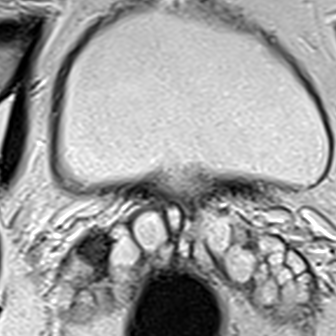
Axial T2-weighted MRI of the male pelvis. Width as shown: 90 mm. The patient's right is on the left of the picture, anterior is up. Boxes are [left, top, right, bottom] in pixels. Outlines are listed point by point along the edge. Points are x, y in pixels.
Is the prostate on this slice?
No. The slice lies above the base of the gland.